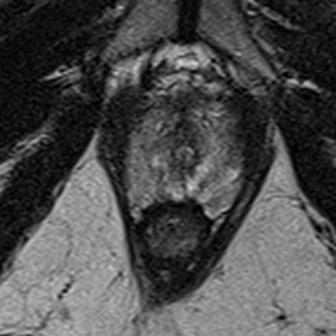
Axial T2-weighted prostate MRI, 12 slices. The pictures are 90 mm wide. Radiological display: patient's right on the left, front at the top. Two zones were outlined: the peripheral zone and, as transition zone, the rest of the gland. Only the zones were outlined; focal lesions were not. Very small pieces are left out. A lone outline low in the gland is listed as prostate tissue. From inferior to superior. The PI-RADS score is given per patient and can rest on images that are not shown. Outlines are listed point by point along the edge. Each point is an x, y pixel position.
Picture 1, apex. The transition zone (TZ) is at outline 187,102 202,127 204,150 197,167 181,174 165,165 160,140 171,120 169,108.
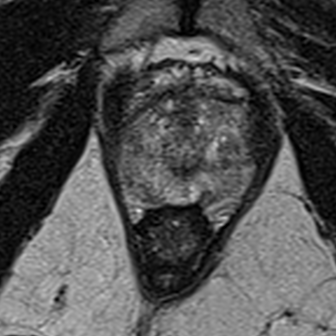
Picture 2, apex. Position of the transition zone (TZ): outline 182,95 206,98 211,136 201,163 181,174 162,162 153,132 156,105.
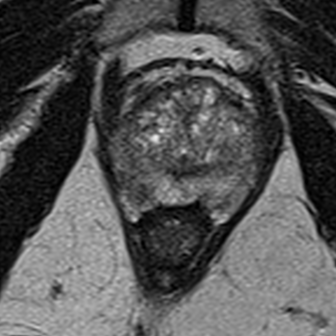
Picture 3, apex. Position of the transition zone (TZ): outline 181,85 211,85 247,112 228,159 206,173 160,173 133,154 124,131 140,104.
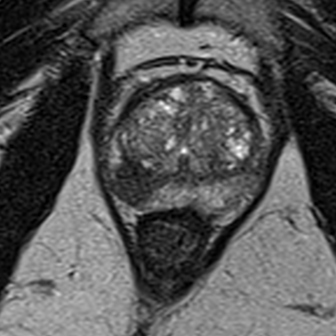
Picture 4, mid-gland. Transition zone (TZ): outline 189,80 222,87 247,110 252,152 233,171 192,180 144,173 114,130 138,99.
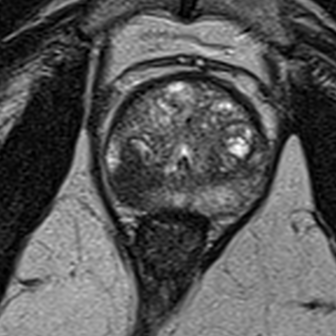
Picture 5, mid-gland. Transition zone (TZ): outline 170,80 220,85 244,103 259,140 236,173 165,182 124,163 112,129 133,99.
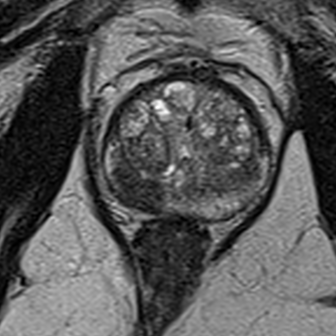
Picture 6, mid-gland. The transition zone (TZ) is at outline 165,79 230,91 260,129 253,154 198,186 167,188 138,176 110,124.
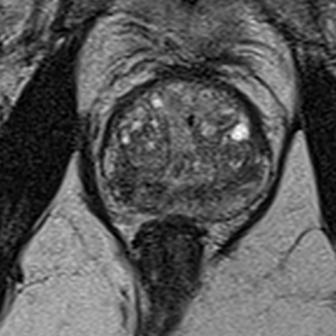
Picture 7, mid-gland. Position of the transition zone (TZ): outline 165,79 215,84 253,116 257,146 230,186 168,193 123,166 111,122.
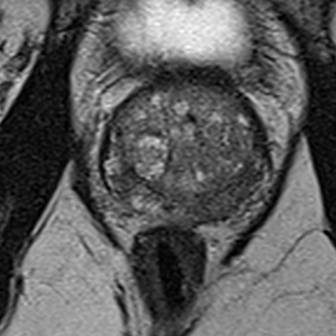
Picture 8, mid-gland. Position of the transition zone (TZ): outline 172,79 232,94 259,135 242,168 210,193 172,197 145,187 111,141 119,111.
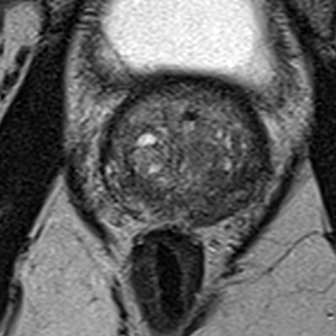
Picture 9, base. Position of the transition zone (TZ): outline 165,84 210,86 235,101 257,142 239,178 215,193 172,195 116,166 113,126.
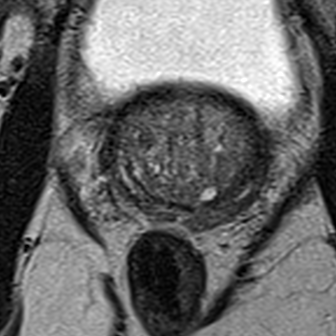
Picture 10, base. Position of the transition zone (TZ): outline 165,93 230,107 255,145 252,171 201,207 140,197 113,148 131,111.
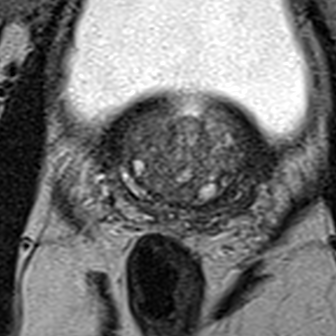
Picture 11, base. Transition zone (TZ): outline 156,109 235,119 248,138 239,167 189,200 140,190 123,173 118,145.
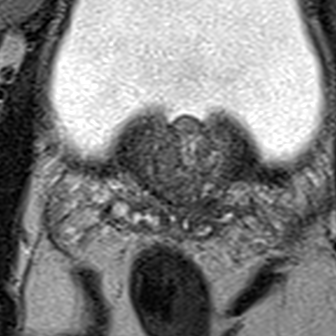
Picture 12, base. Transition zone (TZ): outline 156,120 219,122 235,133 240,160 210,199 170,201 138,167 136,137.
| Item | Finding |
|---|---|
| Gland | 44 x 37 mm (transverse x anteroposterior) at its widest |
| Transition zone | about 65% of the outlined gland |
| Peripheral zone | about 35% of the outlined gland |
| PI-RADS | 4 (clinically significant cancer likely) |